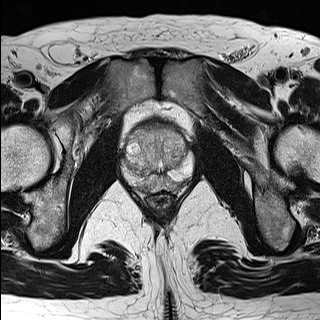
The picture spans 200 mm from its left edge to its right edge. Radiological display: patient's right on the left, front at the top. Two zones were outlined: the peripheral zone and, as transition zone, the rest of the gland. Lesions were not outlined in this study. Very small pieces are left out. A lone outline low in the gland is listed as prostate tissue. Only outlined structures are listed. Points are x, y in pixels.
- T2-weighted prostate MRI, transverse slice.
- Position of the peripheral zone (PZ): (172, 178).
- The transition zone is at (152, 147).
- On this slice the prostate is 46 mm wide and 44 mm front to back.